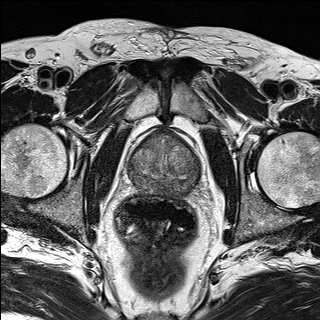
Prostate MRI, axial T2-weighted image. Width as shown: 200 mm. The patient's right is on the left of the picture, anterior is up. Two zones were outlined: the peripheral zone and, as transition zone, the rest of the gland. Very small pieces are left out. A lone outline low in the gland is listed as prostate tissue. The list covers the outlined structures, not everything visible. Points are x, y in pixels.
- Peripheral zone (PZ): (183, 182).
- Position of the transition zone: (161, 155).
- The transition zone makes up about 60% of the gland's cross-section.